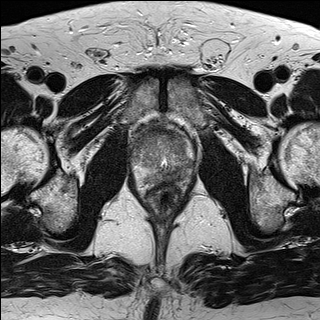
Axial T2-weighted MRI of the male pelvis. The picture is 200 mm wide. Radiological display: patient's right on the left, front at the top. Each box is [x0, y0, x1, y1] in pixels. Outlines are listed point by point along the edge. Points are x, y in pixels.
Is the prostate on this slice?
Yes.
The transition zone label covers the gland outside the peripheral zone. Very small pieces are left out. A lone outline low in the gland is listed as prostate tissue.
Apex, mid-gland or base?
Apex.
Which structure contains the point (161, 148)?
The prostate.